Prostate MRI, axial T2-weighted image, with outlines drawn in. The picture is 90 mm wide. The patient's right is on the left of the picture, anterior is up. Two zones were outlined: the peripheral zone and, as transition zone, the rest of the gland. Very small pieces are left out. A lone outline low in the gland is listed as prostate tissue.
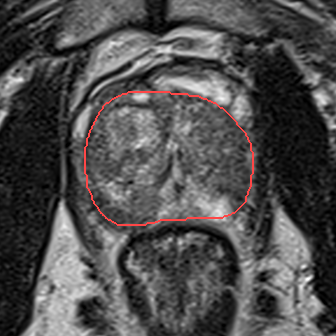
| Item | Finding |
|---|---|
| Red | prostate tissue |